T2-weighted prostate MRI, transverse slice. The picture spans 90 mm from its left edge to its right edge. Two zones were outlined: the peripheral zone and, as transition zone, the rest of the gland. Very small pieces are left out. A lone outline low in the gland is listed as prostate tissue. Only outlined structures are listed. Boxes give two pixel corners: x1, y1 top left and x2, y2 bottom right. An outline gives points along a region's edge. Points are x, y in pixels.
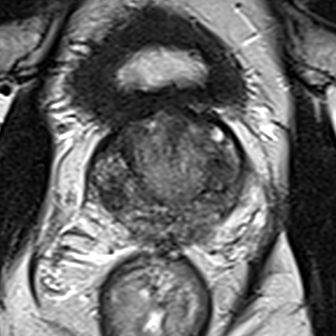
Findings: The peripheral zone (PZ) is at outline 246,174 254,185 254,201 247,215 230,232 212,241 125,241 96,222 86,205 87,192 93,187 103,207 120,224 144,236 157,239 190,236 217,225 233,210 243,192. Transition zone: box x1=91 y1=113 x2=247 y2=239. On this slice the prostate is 45 mm wide and 35 mm front to back. About 85% of the gland's area here is transition zone. The peripheral zone has higher T2 signal than the transition zone.